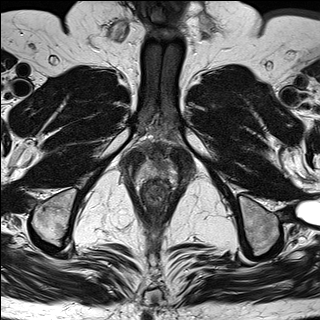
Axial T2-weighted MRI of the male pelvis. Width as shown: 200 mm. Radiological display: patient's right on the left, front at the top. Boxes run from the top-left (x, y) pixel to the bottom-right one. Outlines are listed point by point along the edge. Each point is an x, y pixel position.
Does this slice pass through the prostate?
The prostate is not on this slice. The slice lies below the apex of the gland.